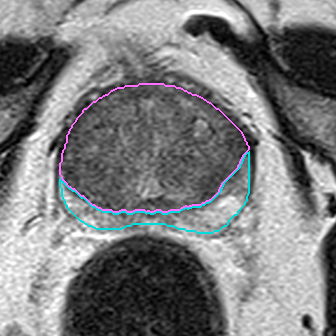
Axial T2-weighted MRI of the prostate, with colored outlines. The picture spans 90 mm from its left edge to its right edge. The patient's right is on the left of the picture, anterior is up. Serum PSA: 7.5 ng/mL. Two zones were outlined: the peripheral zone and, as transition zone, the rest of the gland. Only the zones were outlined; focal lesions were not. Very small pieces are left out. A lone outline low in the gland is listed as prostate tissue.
Outlines: The cyan line outlines the peripheral zone (PZ). The magenta line outlines the transition zone.
The gland measures 51 mm transverse by 41 mm anteroposterior on this slice. The peripheral zone is hyperintense to the transition zone.